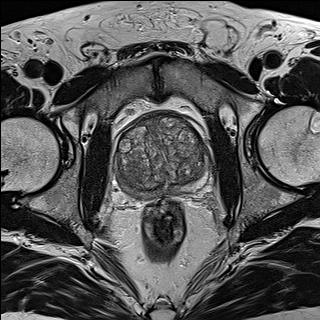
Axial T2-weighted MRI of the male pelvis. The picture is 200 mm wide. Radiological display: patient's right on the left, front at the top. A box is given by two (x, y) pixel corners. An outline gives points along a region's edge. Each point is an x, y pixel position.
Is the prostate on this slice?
Yes.
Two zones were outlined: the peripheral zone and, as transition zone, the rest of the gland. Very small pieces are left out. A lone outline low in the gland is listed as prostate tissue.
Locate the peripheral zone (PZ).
Outline (115, 161) (118, 170) (122, 177) (132, 187) (145, 191) (152, 190) (163, 185) (179, 184) (183, 182) (194, 181) (203, 177) (206, 169) (209, 173) (209, 179) (206, 186) (197, 191) (173, 192) (157, 196) (153, 199) (138, 199) (130, 196) (121, 188) (118, 182).
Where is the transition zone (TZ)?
Outline (155, 112) (176, 114) (193, 127) (206, 151) (204, 177) (145, 191) (131, 187) (122, 178) (115, 161) (122, 136) (138, 120).